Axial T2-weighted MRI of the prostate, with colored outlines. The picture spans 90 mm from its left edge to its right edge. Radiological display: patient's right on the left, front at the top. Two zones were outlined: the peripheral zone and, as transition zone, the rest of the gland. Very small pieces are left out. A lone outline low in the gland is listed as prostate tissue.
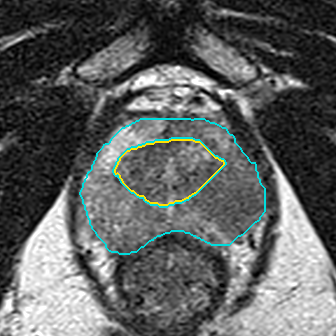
Outlines: Outlined in cyan: the peripheral zone. The yellow line outlines the transition zone (TZ).
On this slice the prostate is 50 mm wide and 37 mm front to back. About 25% of the gland's area here is transition zone.